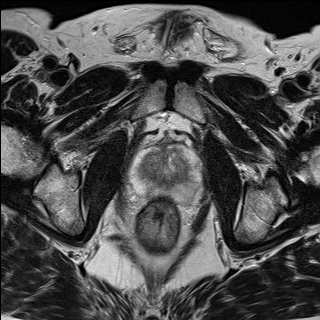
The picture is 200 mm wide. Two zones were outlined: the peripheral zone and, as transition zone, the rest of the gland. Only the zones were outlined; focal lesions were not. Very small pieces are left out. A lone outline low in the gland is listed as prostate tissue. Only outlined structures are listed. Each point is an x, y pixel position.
{"study": "Axial T2W image from a prostate MRI", "peripheral zone (PZ)": "(184, 192)", "transition zone": "(166, 168)", "gland size": "46 x 39 mm (transverse x anteroposterior)", "transition zone share": "about 40% of the gland's area", "peripheral zone signal": "hyperintense to the transition zone"}